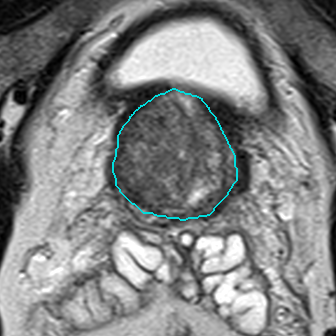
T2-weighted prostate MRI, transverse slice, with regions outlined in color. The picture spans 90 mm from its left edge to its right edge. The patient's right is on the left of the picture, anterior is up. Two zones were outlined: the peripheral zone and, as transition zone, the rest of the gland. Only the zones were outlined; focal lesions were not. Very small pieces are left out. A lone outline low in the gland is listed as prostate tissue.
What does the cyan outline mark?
The transition zone (TZ).
Level: base.